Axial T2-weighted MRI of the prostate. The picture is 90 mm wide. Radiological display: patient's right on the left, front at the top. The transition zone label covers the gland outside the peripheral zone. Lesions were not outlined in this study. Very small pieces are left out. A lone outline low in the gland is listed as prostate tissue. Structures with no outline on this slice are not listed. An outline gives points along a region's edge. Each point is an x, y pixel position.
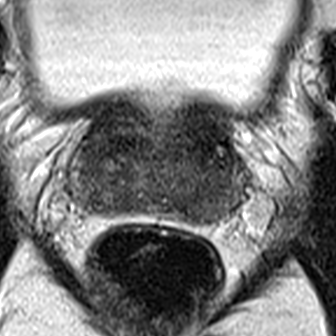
{"level": "base", "transition zone": "outline (154, 130) (201, 144) (238, 174) (239, 195) (220, 218) (104, 211) (82, 196) (78, 170) (92, 148)"}